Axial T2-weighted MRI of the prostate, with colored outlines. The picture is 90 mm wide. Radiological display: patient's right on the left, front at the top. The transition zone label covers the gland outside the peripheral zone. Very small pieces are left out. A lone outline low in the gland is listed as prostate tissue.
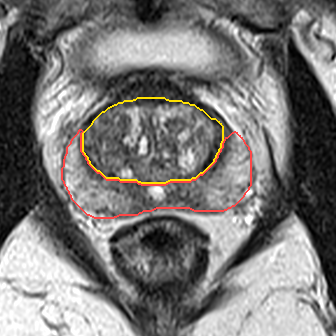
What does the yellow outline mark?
The transition zone (TZ).
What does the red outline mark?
The peripheral zone.
This slice is at the mid-gland. On this slice the prostate is 51 mm wide and 33 mm front to back. About 55% of the gland's area here is transition zone.